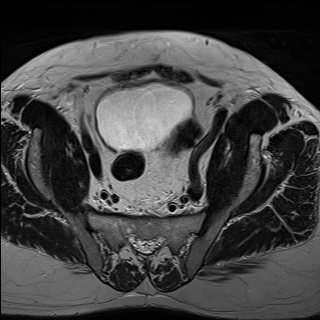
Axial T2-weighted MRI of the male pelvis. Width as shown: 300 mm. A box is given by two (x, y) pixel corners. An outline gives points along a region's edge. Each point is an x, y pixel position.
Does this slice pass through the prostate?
No. The slice is superior to the prostate base.